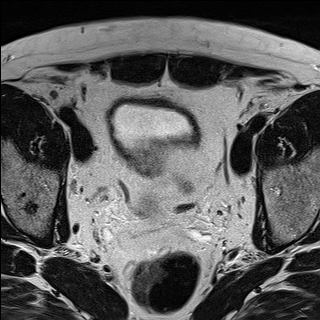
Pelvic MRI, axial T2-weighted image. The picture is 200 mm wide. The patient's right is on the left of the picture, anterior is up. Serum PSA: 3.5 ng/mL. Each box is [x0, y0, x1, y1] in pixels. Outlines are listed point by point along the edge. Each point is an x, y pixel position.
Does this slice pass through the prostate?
This slice does not pass through the prostate. The slice is superior to the prostate base.